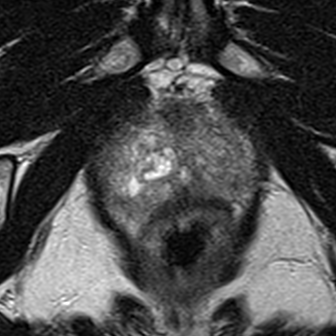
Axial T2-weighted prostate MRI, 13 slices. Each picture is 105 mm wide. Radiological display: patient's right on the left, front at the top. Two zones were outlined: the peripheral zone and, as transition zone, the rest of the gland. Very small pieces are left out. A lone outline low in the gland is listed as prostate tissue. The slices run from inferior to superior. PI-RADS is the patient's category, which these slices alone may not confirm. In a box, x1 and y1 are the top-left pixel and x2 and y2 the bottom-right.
Picture 1, apex. Position of the outlined prostate tissue: box x1=101 y1=106 x2=255 y2=212.
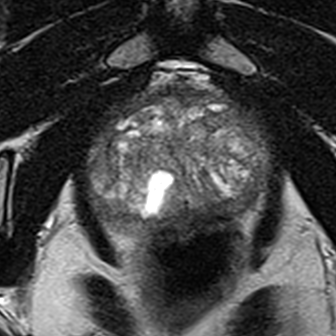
Picture 2, apex. Transition zone: box x1=87 y1=90 x2=271 y2=222.
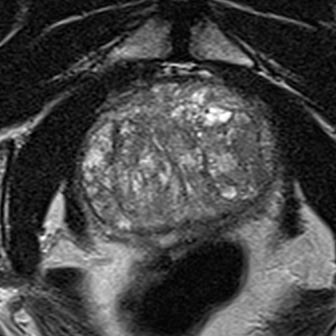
Picture 3, apex. The transition zone is at box x1=79 y1=76 x2=283 y2=228.
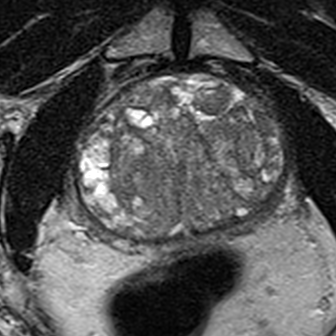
Picture 4, mid-gland. Transition zone: box x1=75 y1=70 x2=287 y2=238.
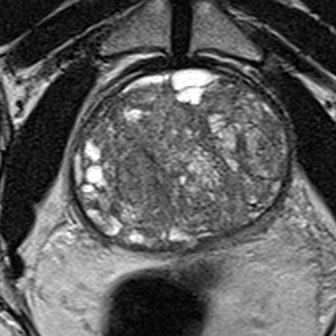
Picture 5, mid-gland. The transition zone is at box x1=73 y1=68 x2=293 y2=244.
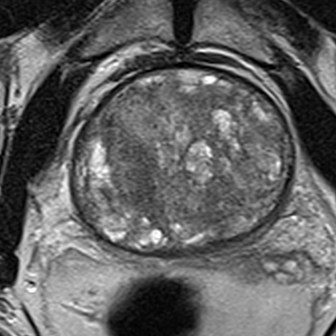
Picture 6, mid-gland. The transition zone is at box x1=73 y1=64 x2=291 y2=252.
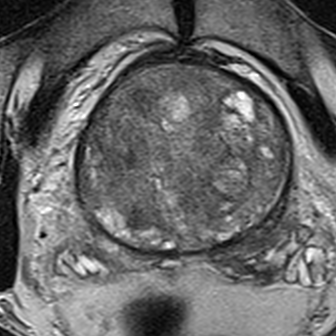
Picture 7. The transition zone is at box x1=79 y1=60 x2=289 y2=252.
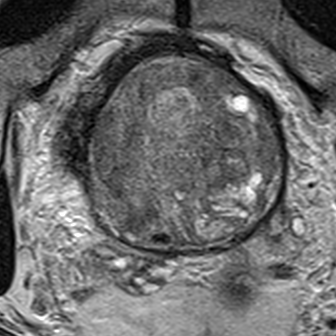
Picture 8. Transition zone: box x1=85 y1=48 x2=287 y2=250.
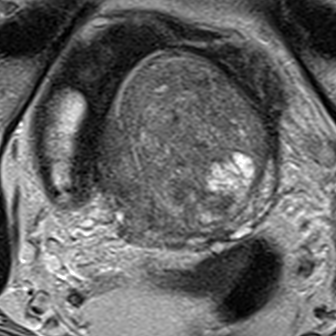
Picture 9. The transition zone is at box x1=99 y1=50 x2=281 y2=246.
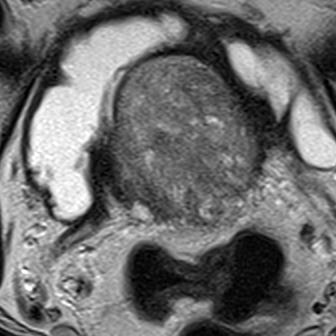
Picture 10, base. Transition zone: box x1=113 y1=54 x2=261 y2=218.
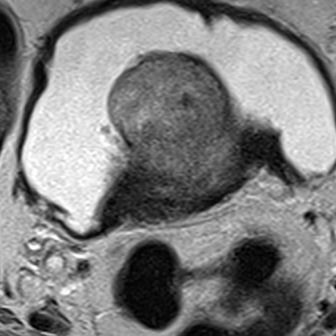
Picture 11, base. Transition zone: box x1=109 y1=56 x2=237 y2=184.
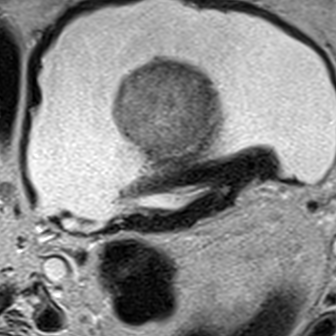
Picture 12, base. Position of the transition zone: box x1=117 y1=60 x2=212 y2=150.
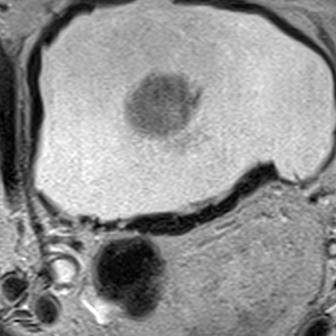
Picture 13, base. Position of the transition zone: box x1=133 y1=76 x2=191 y2=132.
- At its widest the gland measures about 68 mm transverse by 61 mm anteroposterior.
- PI-RADS category: 3, equivocal for clinically significant cancer.